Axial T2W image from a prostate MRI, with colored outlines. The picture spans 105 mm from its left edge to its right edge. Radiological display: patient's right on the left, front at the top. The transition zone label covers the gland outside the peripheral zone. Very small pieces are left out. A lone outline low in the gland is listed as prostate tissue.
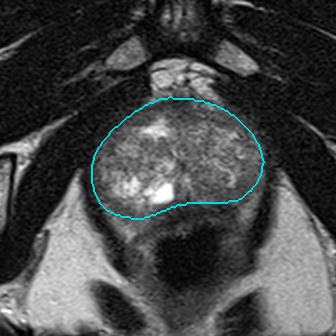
{"cyan": "prostate tissue"}